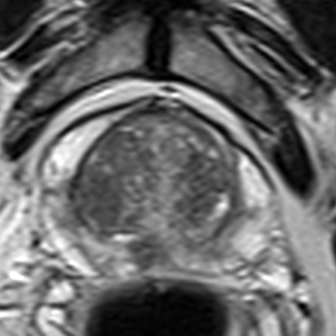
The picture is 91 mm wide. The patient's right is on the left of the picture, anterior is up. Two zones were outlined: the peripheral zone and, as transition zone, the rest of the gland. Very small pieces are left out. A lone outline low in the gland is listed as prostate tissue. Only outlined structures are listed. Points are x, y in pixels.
Axial T2-weighted MRI of the prostate. The slice passes through the prostate at the mid-gland. The peripheral zone (PZ) is at (148, 243). Position of the transition zone (TZ): (158, 164). The transition zone makes up about 55% of the gland's cross-section. The peripheral zone has higher T2 signal than the transition zone.